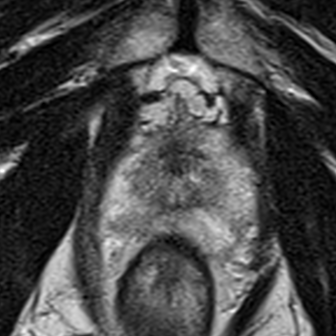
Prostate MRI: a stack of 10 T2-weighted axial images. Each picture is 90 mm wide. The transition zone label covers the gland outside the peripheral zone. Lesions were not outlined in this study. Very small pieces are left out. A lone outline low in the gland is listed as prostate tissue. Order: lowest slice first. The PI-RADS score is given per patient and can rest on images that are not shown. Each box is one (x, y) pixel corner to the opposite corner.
Picture 1, apex. Position of the transition zone: box (133, 128) to (217, 205).
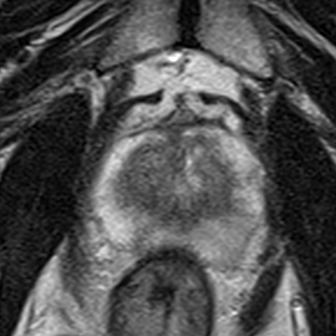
Picture 2, mid-gland. Position of the transition zone: box (119, 123) to (231, 233).
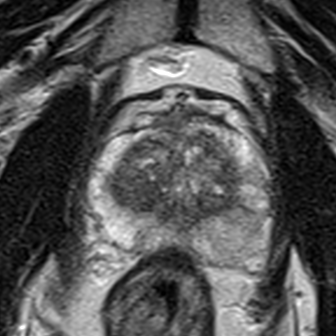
Picture 3, mid-gland. Transition zone: box (112, 115) to (238, 231).
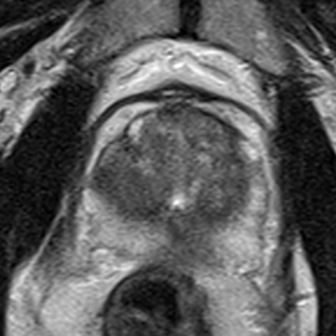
Picture 4, mid-gland. Position of the transition zone: box (89, 105) to (248, 231).
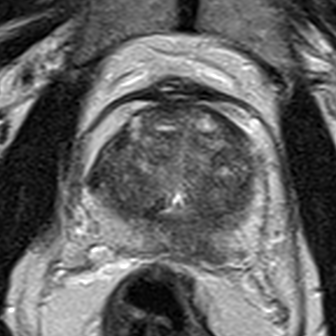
Picture 5, mid-gland. Position of the transition zone: box (87, 102) to (248, 228).
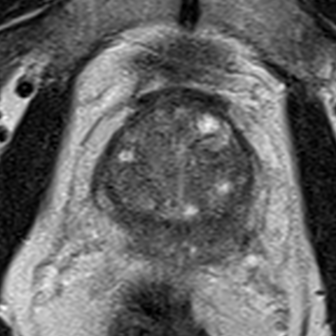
Picture 6, mid-gland. Transition zone: box (98, 98) to (248, 233).
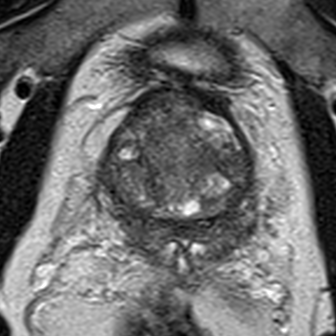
Picture 7, mid-gland. Transition zone: box (105, 88) to (252, 226).
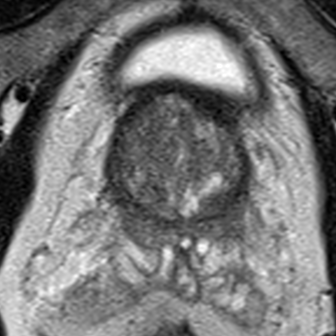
Picture 8, base. The transition zone is at box (110, 86) to (245, 224).
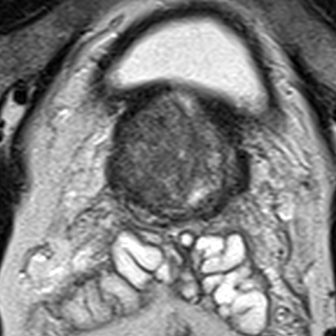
Picture 9, base. The transition zone is at box (112, 88) to (238, 221).
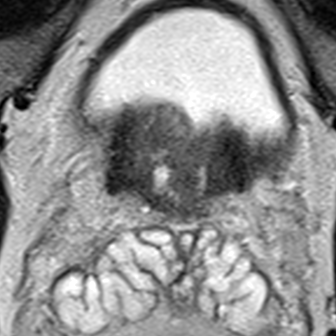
Picture 10, base. Transition zone: box (129, 107) to (224, 212).
Summary: At its widest the gland measures about 49 mm transverse by 43 mm anteroposterior. About 65% of the outlined gland is transition zone. Assessment category: PI-RADS 4 (clinically significant cancer likely).